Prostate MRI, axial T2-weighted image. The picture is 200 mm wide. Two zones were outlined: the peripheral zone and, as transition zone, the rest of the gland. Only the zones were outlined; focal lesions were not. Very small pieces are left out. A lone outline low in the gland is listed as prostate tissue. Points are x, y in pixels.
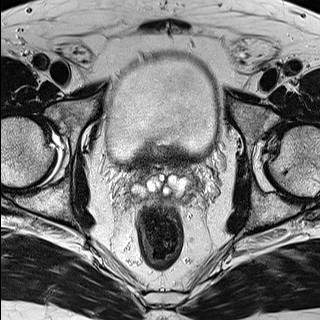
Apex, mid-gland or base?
Base.
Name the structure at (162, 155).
The transition zone (TZ).